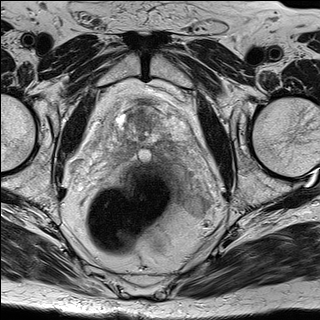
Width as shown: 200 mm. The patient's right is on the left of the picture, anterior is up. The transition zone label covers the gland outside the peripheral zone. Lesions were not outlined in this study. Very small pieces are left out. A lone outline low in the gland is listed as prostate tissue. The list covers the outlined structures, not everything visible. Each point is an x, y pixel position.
{"study": "T2-weighted prostate MRI, transverse slice", "level": "base", "peripheral zone": "right (116, 145); left (176, 131)", "transition zone": "(140, 126)", "gland size": "51 x 31 mm (transverse x anteroposterior)"}